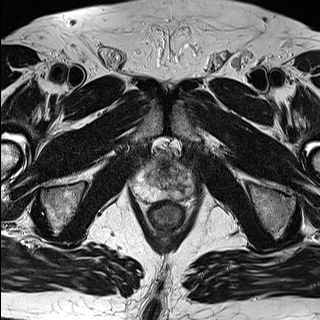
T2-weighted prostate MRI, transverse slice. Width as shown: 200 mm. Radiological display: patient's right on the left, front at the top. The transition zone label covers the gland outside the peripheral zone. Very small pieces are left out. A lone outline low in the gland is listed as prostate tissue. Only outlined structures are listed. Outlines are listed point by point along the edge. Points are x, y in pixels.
{"level": "apex", "peripheral zone": "outline 154,162 158,162 145,177 145,181 149,186 163,191 177,189 184,183 188,171 194,181 193,192 188,197 180,200 163,199 154,203 146,203 139,200 134,190 135,176 145,165", "transition zone (TZ)": "outline 158,162 176,162 183,165 188,170 184,184 178,189 166,191 148,186 145,176", "gland size": "38 x 26 mm (transverse x anteroposterior)", "transition zone share": "about 45% of the gland's area", "peripheral zone signal": "hyperintense to the transition zone"}